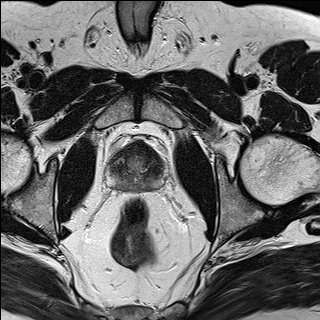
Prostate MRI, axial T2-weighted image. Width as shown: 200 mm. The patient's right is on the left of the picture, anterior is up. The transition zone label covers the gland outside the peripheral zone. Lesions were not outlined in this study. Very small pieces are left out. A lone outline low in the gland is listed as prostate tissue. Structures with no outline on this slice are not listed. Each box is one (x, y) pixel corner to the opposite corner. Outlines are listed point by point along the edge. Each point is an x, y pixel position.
{"peripheral zone (PZ)": "outline 108,163 118,174 137,178 146,178 156,175 165,167 165,181 159,189 152,191 124,192 122,190 114,190 105,181 105,171", "transition zone": "box (109, 140) to (165, 178)", "gland size": "38 x 33 mm (transverse x anteroposterior)", "transition zone share": "about 60% of the gland's area", "peripheral zone signal": "hyperintense to the transition zone"}